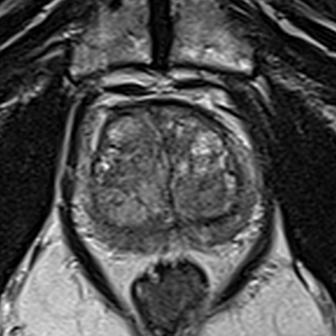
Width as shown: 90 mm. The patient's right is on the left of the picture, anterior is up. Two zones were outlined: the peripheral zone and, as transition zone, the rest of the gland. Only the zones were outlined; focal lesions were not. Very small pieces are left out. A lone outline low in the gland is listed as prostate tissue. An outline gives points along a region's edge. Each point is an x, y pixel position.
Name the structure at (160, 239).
The peripheral zone.
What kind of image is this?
Axial T2W image from a prostate MRI.
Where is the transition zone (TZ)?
Outline 149,100 213,116 235,145 242,196 224,223 121,235 98,212 89,152 115,106.